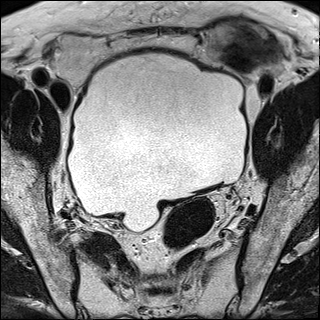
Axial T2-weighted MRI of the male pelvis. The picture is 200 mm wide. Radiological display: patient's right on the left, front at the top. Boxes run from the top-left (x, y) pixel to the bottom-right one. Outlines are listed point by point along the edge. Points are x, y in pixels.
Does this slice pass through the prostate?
No. The slice lies above the base of the gland.